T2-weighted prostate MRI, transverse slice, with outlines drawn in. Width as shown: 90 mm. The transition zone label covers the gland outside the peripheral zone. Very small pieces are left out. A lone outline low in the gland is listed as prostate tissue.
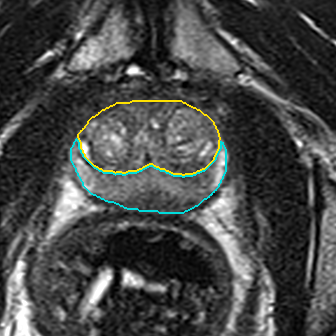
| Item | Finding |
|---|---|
| Cyan | peripheral zone |
| Yellow | transition zone (TZ) |
On this slice the prostate is 42 mm wide and 31 mm front to back.